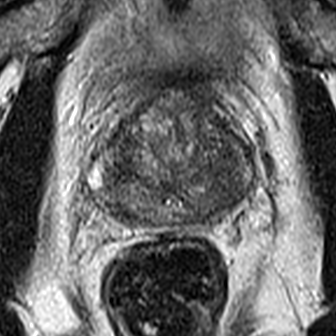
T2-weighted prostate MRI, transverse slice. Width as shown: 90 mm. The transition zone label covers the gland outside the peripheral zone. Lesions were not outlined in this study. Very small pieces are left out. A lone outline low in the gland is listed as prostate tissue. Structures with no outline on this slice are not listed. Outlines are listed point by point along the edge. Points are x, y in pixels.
- The transition zone (TZ) is at outline 164,88 198,91 226,116 248,146 252,178 242,198 214,215 178,226 131,223 98,201 92,164 131,112.